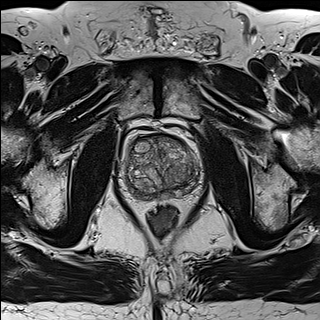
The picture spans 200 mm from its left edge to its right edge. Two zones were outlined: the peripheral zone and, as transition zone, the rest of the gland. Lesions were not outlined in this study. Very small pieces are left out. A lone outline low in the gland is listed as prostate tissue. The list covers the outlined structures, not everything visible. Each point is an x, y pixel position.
T2-weighted prostate MRI, transverse slice. The transition zone (TZ) is at (157, 164).